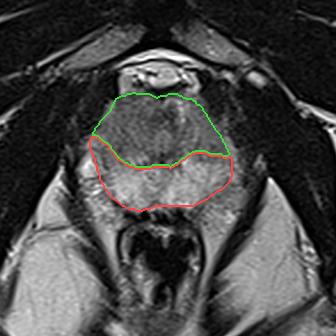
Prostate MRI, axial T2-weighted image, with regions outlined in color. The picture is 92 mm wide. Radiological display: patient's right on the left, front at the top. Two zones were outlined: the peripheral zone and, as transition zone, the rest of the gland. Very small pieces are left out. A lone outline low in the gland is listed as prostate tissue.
{"red": "peripheral zone (PZ)", "green": "transition zone (TZ)"}